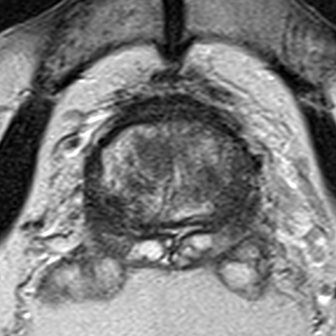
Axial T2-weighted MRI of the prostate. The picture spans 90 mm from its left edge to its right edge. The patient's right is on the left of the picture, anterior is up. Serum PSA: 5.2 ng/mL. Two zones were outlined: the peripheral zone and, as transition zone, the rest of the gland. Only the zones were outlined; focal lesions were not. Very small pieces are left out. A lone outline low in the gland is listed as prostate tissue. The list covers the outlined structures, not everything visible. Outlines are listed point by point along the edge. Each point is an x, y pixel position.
- Transition zone: outline 157,102 205,109 248,141 258,186 237,223 148,237 100,221 88,196 90,157 129,111.